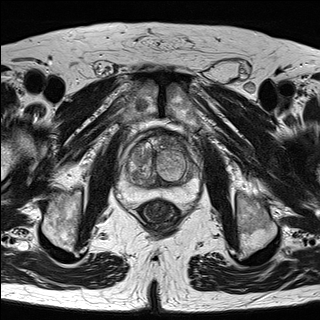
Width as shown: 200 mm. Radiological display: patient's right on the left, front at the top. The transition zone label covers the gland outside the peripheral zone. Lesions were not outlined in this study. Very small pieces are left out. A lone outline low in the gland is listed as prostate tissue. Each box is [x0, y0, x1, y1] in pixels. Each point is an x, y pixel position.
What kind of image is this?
Prostate MRI, axial T2-weighted image.
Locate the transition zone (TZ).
Box [125, 134, 198, 188].
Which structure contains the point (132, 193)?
The peripheral zone (PZ).